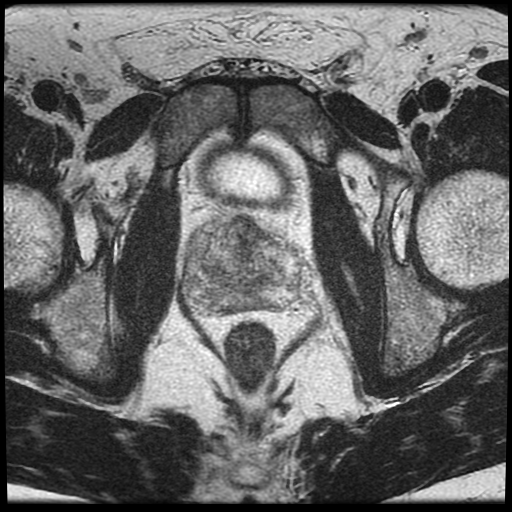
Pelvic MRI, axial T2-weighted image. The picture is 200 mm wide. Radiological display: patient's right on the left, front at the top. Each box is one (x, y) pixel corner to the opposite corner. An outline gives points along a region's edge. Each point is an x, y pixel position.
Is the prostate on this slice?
Yes.
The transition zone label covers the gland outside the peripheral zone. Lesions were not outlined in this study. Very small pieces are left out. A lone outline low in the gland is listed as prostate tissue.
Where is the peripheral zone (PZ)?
Outline 207,221 214,225 214,232 204,267 219,285 248,294 262,290 275,272 271,248 274,232 289,239 302,256 300,297 281,310 252,310 218,317 195,313 183,291 184,264 190,236.
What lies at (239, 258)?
The transition zone.